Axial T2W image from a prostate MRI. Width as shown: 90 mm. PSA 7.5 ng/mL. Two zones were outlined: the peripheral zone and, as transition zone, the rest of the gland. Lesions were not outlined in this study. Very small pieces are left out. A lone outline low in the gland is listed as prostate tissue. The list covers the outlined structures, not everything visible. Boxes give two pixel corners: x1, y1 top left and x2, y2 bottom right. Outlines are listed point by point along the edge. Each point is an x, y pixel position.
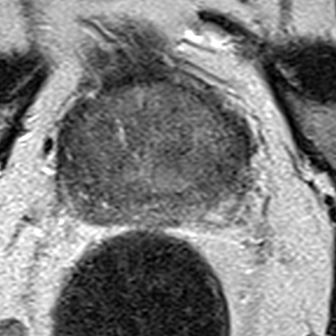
Position of the peripheral zone: outline 242,177 241,192 227,213 219,218 190,223 96,223 85,220 69,206 61,185 62,179 75,190 103,204 135,209 208,195 235,183. Transition zone: box x1=61 y1=83 x2=246 y2=209. The transition zone makes up about 85% of the gland's cross-section.